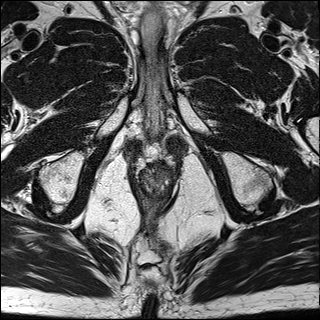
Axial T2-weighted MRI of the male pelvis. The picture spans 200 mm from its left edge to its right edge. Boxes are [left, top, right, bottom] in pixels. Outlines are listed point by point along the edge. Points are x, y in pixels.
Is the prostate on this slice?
No. The slice is inferior to the prostate apex.